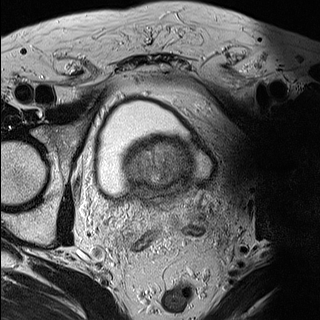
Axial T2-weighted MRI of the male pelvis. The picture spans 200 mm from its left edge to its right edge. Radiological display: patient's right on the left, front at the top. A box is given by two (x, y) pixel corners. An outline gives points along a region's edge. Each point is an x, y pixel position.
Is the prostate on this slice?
Yes.
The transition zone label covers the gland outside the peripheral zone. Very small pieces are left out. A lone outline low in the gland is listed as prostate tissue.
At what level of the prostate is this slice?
Base.
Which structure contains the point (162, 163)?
The transition zone (TZ).